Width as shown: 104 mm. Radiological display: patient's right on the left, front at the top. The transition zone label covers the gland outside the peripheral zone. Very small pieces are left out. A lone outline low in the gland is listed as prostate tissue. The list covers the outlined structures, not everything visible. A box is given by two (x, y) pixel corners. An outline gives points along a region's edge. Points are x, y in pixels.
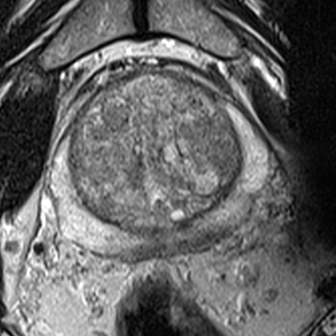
Findings: Axial T2-weighted MRI of the prostate. Level: mid-gland. The peripheral zone (PZ) is at outline (226, 100) (241, 108) (270, 151) (261, 194) (251, 214) (231, 234) (207, 250) (126, 261) (80, 246) (62, 228) (52, 190) (52, 172) (56, 152) (71, 131) (74, 140) (70, 165) (74, 183) (82, 199) (109, 220) (138, 230) (165, 230) (198, 216) (224, 198) (233, 187) (239, 168) (239, 149). Position of the transition zone (TZ): box (70, 73)-(239, 230). The transition zone makes up about 65% of the gland's cross-section.